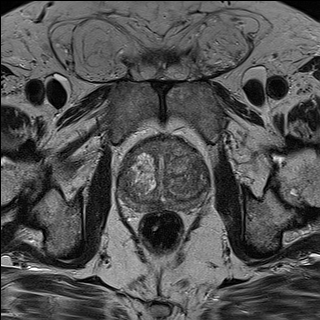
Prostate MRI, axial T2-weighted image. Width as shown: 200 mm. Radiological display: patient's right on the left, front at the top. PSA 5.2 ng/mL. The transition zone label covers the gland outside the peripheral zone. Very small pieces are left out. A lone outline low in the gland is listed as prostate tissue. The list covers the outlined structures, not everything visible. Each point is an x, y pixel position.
- Position of the peripheral zone (PZ): (188, 204).
- Transition zone (TZ): (165, 168).
- The gland measures 56 mm transverse by 46 mm anteroposterior on this slice.